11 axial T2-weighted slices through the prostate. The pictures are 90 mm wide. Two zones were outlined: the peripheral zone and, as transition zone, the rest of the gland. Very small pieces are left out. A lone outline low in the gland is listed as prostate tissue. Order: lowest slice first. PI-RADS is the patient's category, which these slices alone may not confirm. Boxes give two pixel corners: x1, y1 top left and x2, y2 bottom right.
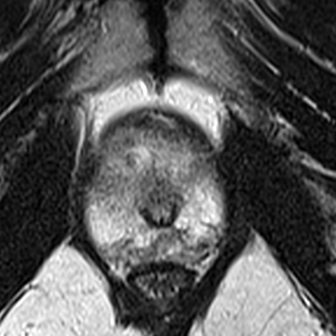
Picture 1, apex. Position of the transition zone (TZ): box x1=86 y1=114 x2=213 y2=226.
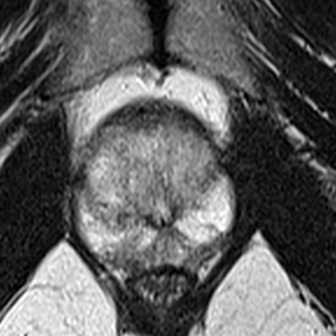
Picture 2, apex. Position of the transition zone (TZ): box x1=78 y1=105 x2=220 y2=226.
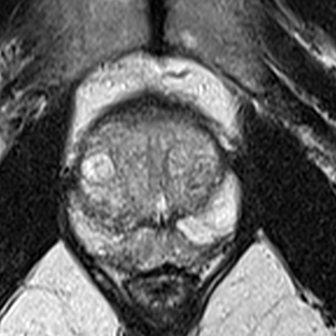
Picture 3, apex. Position of the transition zone (TZ): box x1=70 y1=105 x2=230 y2=226.
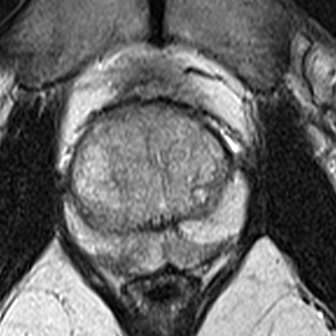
Picture 4, mid-gland. Transition zone (TZ): box x1=67 y1=100 x2=234 y2=231.
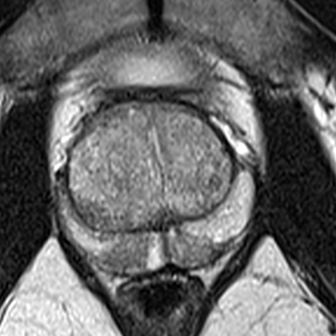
Picture 5, mid-gland. Transition zone (TZ): box x1=64 y1=101 x2=241 y2=231.
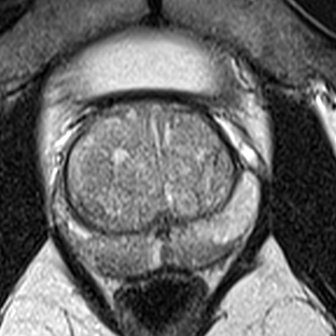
Picture 6, mid-gland. The transition zone (TZ) is at box x1=57 y1=96 x2=245 y2=233.
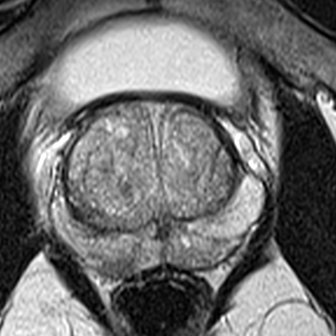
Picture 7, mid-gland. Transition zone (TZ): box x1=60 y1=103 x2=246 y2=231.
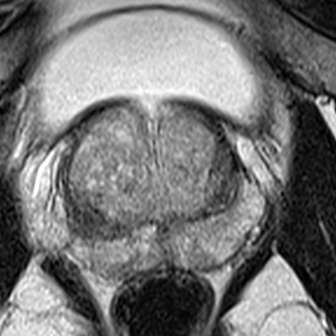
Picture 8, mid-gland. Position of the transition zone (TZ): box x1=62 y1=103 x2=239 y2=236.
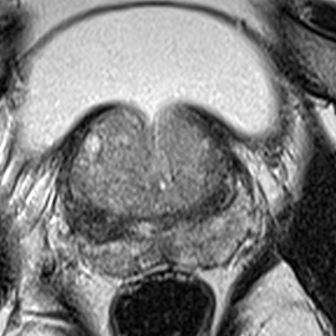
Picture 9, base. The transition zone (TZ) is at box x1=62 y1=107 x2=241 y2=240.
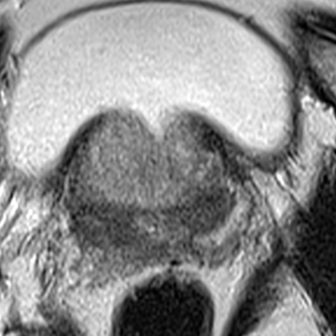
Picture 10, base. Transition zone (TZ): box x1=70 y1=114 x2=234 y2=210.
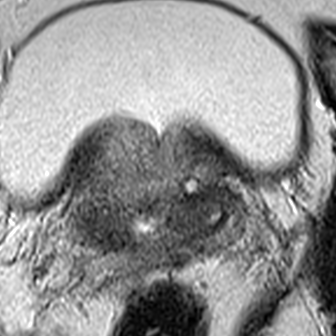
Picture 11, base. The transition zone (TZ) is at box x1=83 y1=119 x2=217 y2=205.
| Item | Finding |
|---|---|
| Gland | 59 x 46 mm (transverse x anteroposterior) at its widest |
| Transition zone | about 65% of the outlined gland |
| PI-RADS | 4 (clinically significant cancer likely) |